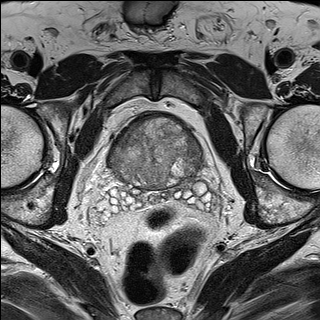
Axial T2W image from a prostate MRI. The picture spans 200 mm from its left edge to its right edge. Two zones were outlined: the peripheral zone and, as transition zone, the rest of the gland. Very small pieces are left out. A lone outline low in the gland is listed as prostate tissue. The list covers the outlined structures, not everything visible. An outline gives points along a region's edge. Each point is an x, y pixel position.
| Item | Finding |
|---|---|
| Transition zone (TZ) | outline (148, 111) (163, 111) (181, 118) (203, 147) (202, 162) (192, 176) (160, 190) (124, 183) (109, 161) (111, 145) (121, 131) |